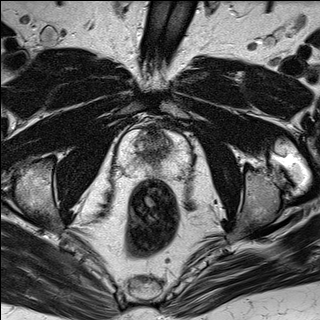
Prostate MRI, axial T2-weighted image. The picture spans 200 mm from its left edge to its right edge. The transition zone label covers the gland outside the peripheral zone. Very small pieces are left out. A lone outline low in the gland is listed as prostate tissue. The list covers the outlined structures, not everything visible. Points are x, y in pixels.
The peripheral zone is at (180, 156). Transition zone (TZ): (152, 144). The gland measures 48 mm transverse by 30 mm anteroposterior on this slice. The peripheral zone is hyperintense to the transition zone.